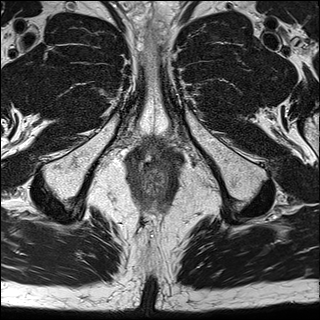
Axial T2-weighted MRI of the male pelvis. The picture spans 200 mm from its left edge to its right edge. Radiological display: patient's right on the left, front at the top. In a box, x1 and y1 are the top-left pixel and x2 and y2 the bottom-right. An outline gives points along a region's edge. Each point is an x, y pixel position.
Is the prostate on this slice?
No. The slice lies below the apex of the gland.